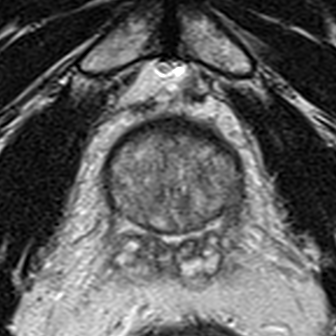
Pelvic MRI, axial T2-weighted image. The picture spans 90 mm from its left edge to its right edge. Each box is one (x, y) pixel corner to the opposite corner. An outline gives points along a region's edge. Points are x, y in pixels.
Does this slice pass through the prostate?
Yes.
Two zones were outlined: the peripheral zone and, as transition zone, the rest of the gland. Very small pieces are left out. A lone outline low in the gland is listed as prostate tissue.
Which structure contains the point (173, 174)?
The transition zone.